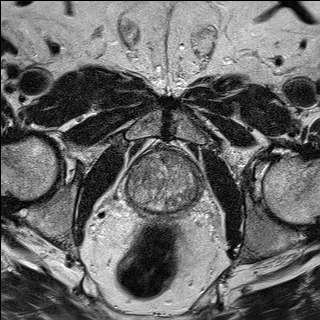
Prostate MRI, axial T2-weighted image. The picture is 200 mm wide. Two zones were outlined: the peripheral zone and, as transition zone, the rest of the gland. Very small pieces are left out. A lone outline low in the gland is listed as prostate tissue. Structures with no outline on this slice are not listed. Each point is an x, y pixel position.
- Peripheral zone: (177, 214).
- Transition zone: (165, 181).
- On this slice the prostate is 48 mm wide and 44 mm front to back.
- The transition zone makes up about 90% of the gland's cross-section.